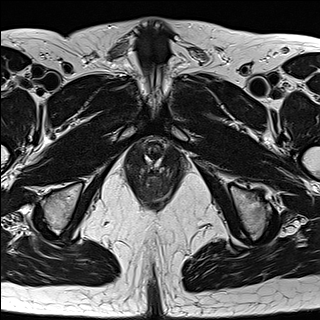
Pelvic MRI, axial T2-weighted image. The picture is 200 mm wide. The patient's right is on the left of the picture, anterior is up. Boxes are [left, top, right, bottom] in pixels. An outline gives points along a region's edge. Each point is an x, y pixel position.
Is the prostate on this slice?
No. The slice lies below the apex of the gland.